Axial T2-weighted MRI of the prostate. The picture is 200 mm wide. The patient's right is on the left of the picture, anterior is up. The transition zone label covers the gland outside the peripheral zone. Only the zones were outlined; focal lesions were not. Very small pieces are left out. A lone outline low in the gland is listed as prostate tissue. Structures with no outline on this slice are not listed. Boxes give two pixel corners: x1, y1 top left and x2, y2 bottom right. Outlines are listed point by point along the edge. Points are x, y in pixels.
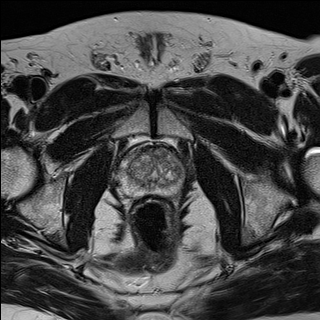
{"peripheral zone": "outline 169,150 179,159 185,171 186,179 178,193 172,196 154,193 134,198 129,197 121,189 118,182 121,162 137,151 141,151 141,154 130,168 130,174 137,182 148,188 163,187 175,182 179,177 179,170 173,162", "transition zone (TZ)": "box x1=130 y1=147 x2=179 y2=188", "gland size": "43 x 32 mm (transverse x anteroposterior)", "transition zone share": "about 55% of the gland's area", "peripheral zone signal": "hyperintense to the transition zone"}